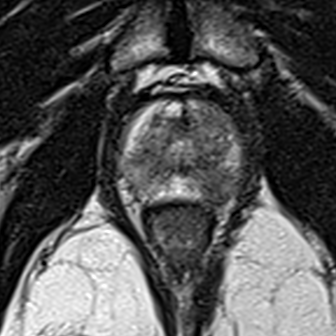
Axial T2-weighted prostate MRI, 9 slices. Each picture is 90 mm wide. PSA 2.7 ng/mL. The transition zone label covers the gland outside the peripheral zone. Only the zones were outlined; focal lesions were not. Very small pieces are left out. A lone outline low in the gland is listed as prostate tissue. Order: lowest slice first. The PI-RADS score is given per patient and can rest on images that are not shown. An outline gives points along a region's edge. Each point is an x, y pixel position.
Picture 1, apex. Position of the peripheral zone (PZ): outline (178, 93) (218, 99) (239, 128) (245, 166) (214, 202) (159, 204) (130, 179) (126, 142) (137, 113), leaving out outline (180, 122) (199, 124) (216, 138) (208, 161) (171, 166) (155, 155) (154, 133).
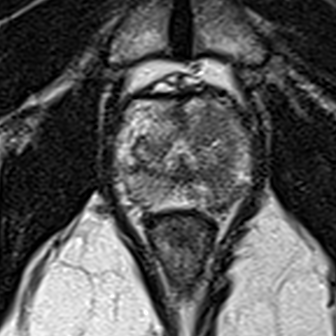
Picture 2, apex. The peripheral zone (PZ) is at outline (151, 95) (181, 106) (207, 98) (242, 115) (252, 168) (231, 202) (157, 211) (124, 193) (112, 137) (125, 111), leaving out outline (188, 118) (206, 118) (219, 126) (224, 138) (219, 158) (193, 172) (176, 172) (154, 162) (144, 146) (150, 128).
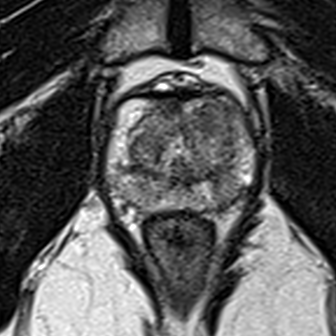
Picture 3, mid-gland. Peripheral zone (PZ): outline (144, 96) (217, 99) (244, 116) (258, 138) (247, 185) (191, 213) (143, 208) (117, 190) (106, 169) (109, 130) (124, 107), leaving out outline (171, 109) (216, 109) (224, 116) (231, 131) (231, 148) (221, 165) (196, 177) (176, 179) (157, 174) (138, 160) (135, 137) (140, 126) (152, 114).
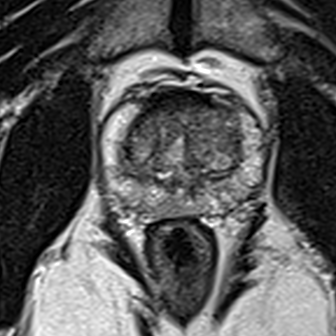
Picture 4, mid-gland. Position of the peripheral zone (PZ): outline (143, 95) (172, 98) (151, 107) (136, 122) (128, 152) (141, 174) (167, 184) (215, 179) (238, 154) (238, 129) (233, 117) (217, 104) (192, 98) (223, 97) (259, 119) (268, 137) (268, 162) (261, 179) (240, 204) (221, 214) (166, 216) (133, 204) (110, 186) (98, 164) (98, 138) (117, 107).
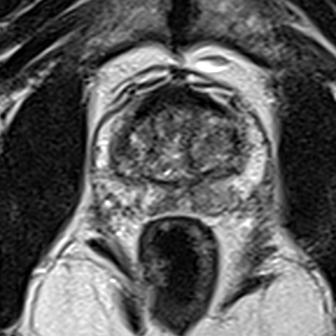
Picture 5, mid-gland. Position of the peripheral zone (PZ): outline (158, 90) (219, 93) (247, 107) (264, 136) (264, 168) (244, 200) (217, 212) (143, 212) (117, 199) (98, 166) (101, 130) (114, 112), leaving out outline (171, 93) (212, 99) (237, 121) (242, 158) (224, 180) (162, 188) (132, 174) (127, 130) (142, 108).
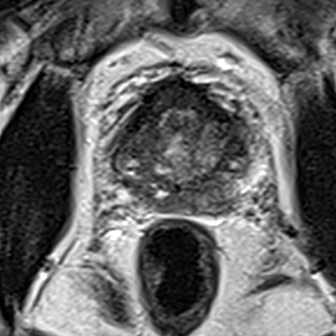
Picture 6, mid-gland. Peripheral zone (PZ): outline (152, 93) (158, 93) (138, 113) (119, 146) (117, 163) (130, 186) (151, 200) (181, 205) (216, 195) (233, 180) (243, 155) (243, 144) (226, 110) (204, 93) (212, 93) (235, 102) (252, 114) (264, 131) (266, 162) (252, 190) (224, 209) (191, 219) (152, 216) (120, 200) (101, 177) (98, 145) (115, 116).
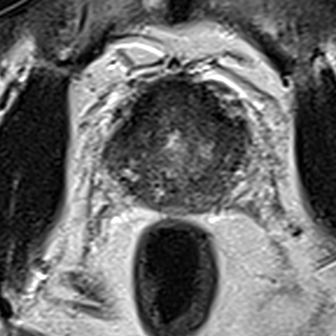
Picture 7, base. The peripheral zone (PZ) is at outline (168, 78) (216, 82) (237, 95) (253, 126) (253, 162) (241, 187) (195, 215) (143, 208) (118, 191) (106, 164) (118, 117), leaving out outline (171, 84) (206, 93) (240, 135) (228, 189) (197, 209) (149, 204) (109, 164) (129, 115).
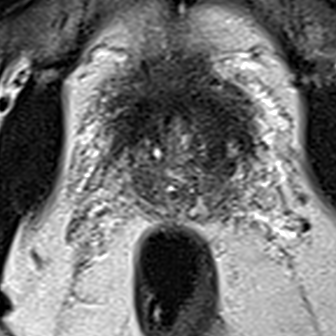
Picture 8, base. Transition zone (TZ): outline (171, 100) (210, 110) (231, 141) (226, 191) (207, 209) (158, 204) (131, 176) (136, 122).
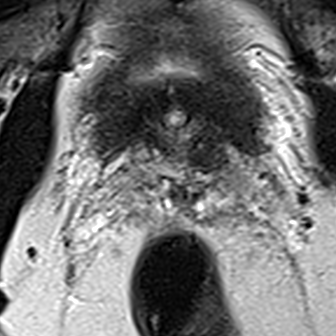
Picture 9, base. The transition zone (TZ) is at outline (166, 106) (197, 110) (213, 123) (213, 144) (205, 154) (176, 159) (146, 146) (144, 121).
{"gland": "45 x 35 mm (transverse x anteroposterior) at its widest", "transition zone": "about 55% of the outlined gland", "PI-RADS": "3 (equivocal for clinically significant cancer)"}